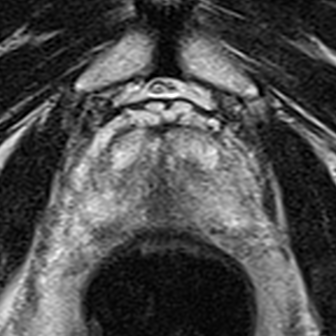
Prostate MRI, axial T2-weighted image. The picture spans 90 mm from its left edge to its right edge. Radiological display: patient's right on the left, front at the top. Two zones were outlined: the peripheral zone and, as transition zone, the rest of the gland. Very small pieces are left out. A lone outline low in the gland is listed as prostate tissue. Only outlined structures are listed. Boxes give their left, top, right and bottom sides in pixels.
- The peripheral zone is at box left=82, top=127, right=252, bottom=231.
- Position of the transition zone (TZ): box left=126, top=155, right=212, bottom=215.
- The transition zone makes up about 30% of the gland's cross-section.
- The peripheral zone is hyperintense to the transition zone.